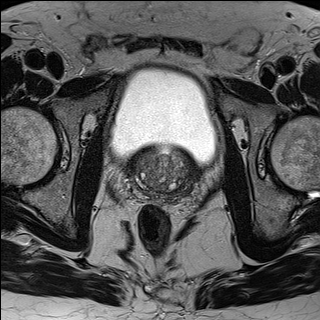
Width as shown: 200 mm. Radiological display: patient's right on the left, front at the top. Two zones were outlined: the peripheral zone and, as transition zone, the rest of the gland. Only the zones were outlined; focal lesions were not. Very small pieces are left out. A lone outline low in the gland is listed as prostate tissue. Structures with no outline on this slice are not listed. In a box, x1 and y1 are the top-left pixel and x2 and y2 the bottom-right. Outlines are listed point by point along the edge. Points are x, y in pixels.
Prostate MRI, axial T2-weighted image. Level: base. Peripheral zone: outline 188,166 190,166 190,176 187,182 178,190 172,193 159,194 158,193 146,192 140,189 135,182 134,172 137,177 145,185 151,188 155,189 168,188 177,183 185,175 188,169. Transition zone (TZ): box x1=134 y1=152 x2=189 y2=189. The transition zone makes up about 80% of the gland's cross-section.